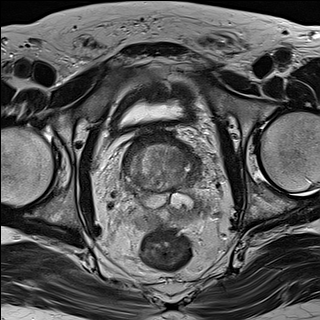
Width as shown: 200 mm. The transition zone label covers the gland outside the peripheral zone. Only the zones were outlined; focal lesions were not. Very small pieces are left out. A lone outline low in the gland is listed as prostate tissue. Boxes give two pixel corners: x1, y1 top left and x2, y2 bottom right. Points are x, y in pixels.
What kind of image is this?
Axial T2W image from a prostate MRI.
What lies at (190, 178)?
The peripheral zone.
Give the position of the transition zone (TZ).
Box x1=123 y1=137 x2=194 y2=193.
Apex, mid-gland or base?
Mid-gland.